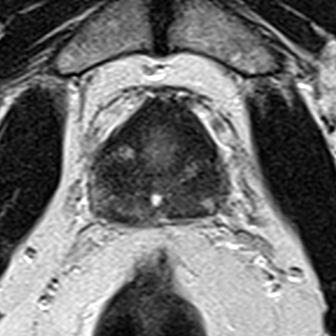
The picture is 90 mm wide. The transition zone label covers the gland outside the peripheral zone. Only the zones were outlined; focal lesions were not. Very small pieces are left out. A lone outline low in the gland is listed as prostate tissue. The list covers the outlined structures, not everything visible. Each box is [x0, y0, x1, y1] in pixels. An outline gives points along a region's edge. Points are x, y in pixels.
Findings: Axial T2-weighted MRI of the prostate. Peripheral zone (PZ): outline 220,155 229,175 229,199 217,214 206,219 182,226 120,226 108,223 92,209 89,173 94,162 106,185 125,198 148,200 158,196 190,200 209,190 215,182 220,170. The transition zone is at box [96, 100, 220, 200]. On this slice the prostate is 38 mm wide and 34 mm front to back. About 70% of the gland's area here is transition zone. The peripheral zone is hyperintense to the transition zone.